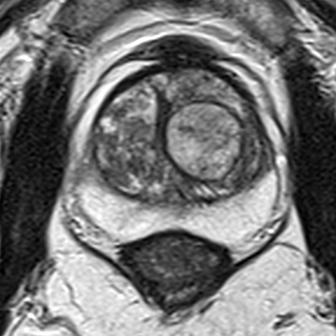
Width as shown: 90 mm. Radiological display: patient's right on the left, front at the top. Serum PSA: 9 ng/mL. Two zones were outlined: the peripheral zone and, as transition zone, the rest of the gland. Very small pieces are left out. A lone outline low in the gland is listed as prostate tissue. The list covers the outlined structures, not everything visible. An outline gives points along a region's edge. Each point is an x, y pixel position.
Findings: Axial T2W image from a prostate MRI. The slice passes through the prostate at the mid-gland. Position of the peripheral zone (PZ): outline (93, 143) (101, 174) (118, 189) (150, 201) (204, 203) (229, 196) (261, 171) (267, 151) (278, 170) (278, 192) (256, 236) (242, 245) (229, 247) (192, 229) (169, 229) (126, 243) (91, 221) (82, 205) (79, 177). Position of the transition zone (TZ): outline (173, 64) (227, 74) (262, 117) (268, 163) (230, 197) (159, 204) (116, 190) (97, 170) (92, 131) (105, 101) (140, 74). The transition zone makes up about 70% of the gland's cross-section. The peripheral zone has higher T2 signal than the transition zone.